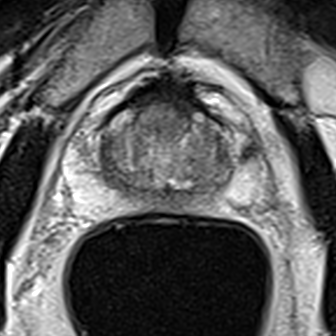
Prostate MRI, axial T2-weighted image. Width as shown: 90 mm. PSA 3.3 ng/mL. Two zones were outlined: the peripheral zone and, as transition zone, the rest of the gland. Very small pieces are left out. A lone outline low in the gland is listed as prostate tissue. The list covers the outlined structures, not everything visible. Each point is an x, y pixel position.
Findings: Peripheral zone (PZ): (96, 191). Transition zone (TZ): (149, 148). On this slice the prostate is 50 mm wide and 29 mm front to back. The peripheral zone is hyperintense to the transition zone.